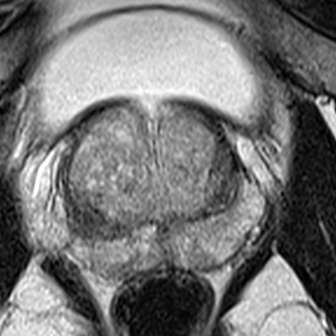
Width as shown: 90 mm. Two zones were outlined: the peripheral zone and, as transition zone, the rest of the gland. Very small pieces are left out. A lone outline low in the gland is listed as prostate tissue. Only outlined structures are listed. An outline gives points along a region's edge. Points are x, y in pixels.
Findings: Axial T2W image from a prostate MRI. Position of the peripheral zone (PZ): outline 240,162 255,178 267,210 232,259 209,268 159,264 117,278 88,266 64,242 62,209 83,236 118,236 137,226 217,210 237,187. Transition zone: outline 167,103 204,115 227,140 239,159 232,198 205,215 119,236 76,233 62,207 64,160 76,138 102,108 153,117.